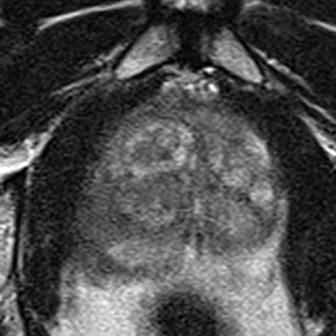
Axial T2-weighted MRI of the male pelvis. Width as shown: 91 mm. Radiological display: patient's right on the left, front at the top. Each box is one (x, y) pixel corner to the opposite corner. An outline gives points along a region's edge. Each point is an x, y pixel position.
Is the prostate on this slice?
Yes.
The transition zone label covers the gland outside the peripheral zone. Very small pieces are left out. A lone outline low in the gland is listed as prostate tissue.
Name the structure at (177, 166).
The prostate.
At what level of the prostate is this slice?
Apex.